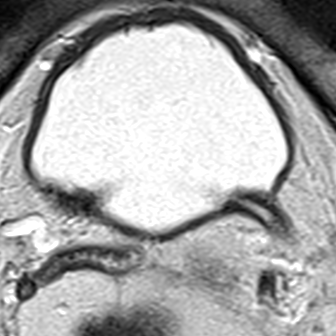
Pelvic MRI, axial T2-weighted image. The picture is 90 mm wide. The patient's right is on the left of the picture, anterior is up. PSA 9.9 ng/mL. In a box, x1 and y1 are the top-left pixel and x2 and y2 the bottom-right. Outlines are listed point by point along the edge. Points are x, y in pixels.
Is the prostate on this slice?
No. The slice is superior to the prostate base.